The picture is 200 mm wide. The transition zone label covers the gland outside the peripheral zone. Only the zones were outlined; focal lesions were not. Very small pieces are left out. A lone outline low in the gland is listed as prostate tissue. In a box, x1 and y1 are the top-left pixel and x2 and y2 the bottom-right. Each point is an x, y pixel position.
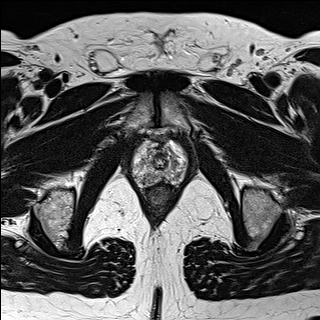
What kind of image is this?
T2-weighted prostate MRI, transverse slice.
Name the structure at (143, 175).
The peripheral zone (PZ).
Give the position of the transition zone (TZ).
Box x1=146 y1=138 x2=170 y2=171.
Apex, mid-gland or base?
Apex.